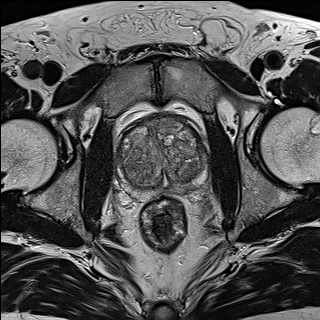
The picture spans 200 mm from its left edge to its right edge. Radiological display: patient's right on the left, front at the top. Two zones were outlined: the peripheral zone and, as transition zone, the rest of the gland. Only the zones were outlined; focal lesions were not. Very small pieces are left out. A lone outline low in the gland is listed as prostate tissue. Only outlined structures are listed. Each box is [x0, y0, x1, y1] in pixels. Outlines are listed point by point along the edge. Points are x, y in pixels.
Findings: T2-weighted prostate MRI, transverse slice. Peripheral zone (PZ): outline 203,150 208,158 208,171 205,179 202,184 196,189 186,194 163,195 153,201 140,201 129,196 119,181 118,178 119,161 121,167 128,180 139,188 154,189 166,182 180,182 190,179 194,177 201,170 203,166 204,161. Transition zone (TZ): box [119, 114, 204, 189]. The gland measures 56 mm transverse by 54 mm anteroposterior on this slice. The transition zone makes up about 80% of the gland's cross-section.